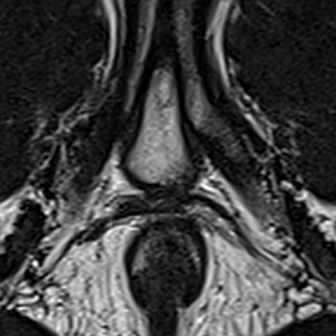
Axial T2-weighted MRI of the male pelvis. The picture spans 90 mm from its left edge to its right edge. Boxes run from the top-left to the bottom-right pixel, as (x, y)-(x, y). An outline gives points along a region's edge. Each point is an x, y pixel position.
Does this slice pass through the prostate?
No. The slice lies below the apex of the gland.